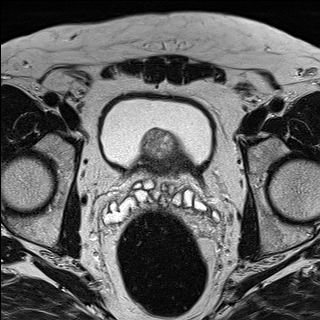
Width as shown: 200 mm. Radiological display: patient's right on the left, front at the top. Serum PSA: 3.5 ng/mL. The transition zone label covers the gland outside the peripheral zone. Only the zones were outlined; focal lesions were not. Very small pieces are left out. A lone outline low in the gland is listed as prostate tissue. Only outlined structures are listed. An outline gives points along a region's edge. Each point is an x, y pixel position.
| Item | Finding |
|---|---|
| Study | Prostate MRI, axial T2-weighted image |
| Level | base |
| Transition zone (TZ) | outline 152,129 162,129 174,136 177,151 168,163 155,164 145,156 144,138 |